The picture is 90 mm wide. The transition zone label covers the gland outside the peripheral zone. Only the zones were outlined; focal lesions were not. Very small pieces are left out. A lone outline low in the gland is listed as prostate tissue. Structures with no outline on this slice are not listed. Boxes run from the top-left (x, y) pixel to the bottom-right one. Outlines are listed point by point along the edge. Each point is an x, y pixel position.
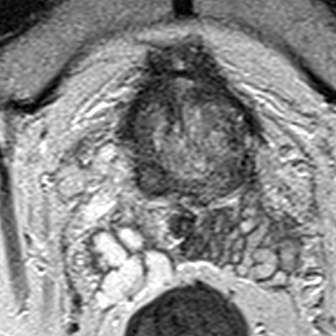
- Prostate MRI, axial T2-weighted image.
- The peripheral zone is at outline 233,102 251,116 255,134 249,152 249,168 232,190 216,194 198,190 154,190 139,178 124,134 125,121 138,107 139,141 149,159 162,172 194,185 222,183 233,172 246,147 246,128.
- Position of the transition zone: box (137, 78) to (246, 185).
- The gland measures 36 mm transverse by 31 mm anteroposterior on this slice.
- About 75% of the gland's area here is transition zone.